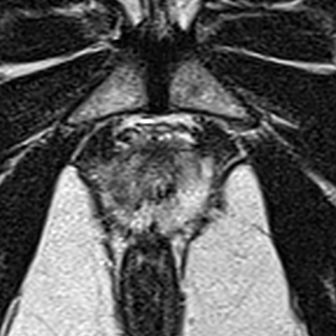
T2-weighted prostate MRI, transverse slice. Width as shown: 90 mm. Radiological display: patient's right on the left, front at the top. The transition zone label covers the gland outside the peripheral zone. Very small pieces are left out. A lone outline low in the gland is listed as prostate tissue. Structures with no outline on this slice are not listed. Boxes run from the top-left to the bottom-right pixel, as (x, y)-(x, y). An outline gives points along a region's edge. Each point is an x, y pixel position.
- This slice is at the apex.
- The peripheral zone is at outline (192, 154) (207, 163) (212, 173) (212, 186) (205, 207) (191, 221) (174, 231) (158, 233) (125, 231) (107, 216) (98, 193) (98, 179) (105, 192) (118, 205) (159, 205) (166, 203) (191, 178).
- The transition zone is at box (100, 147)-(193, 207).
- The peripheral zone has higher T2 signal than the transition zone.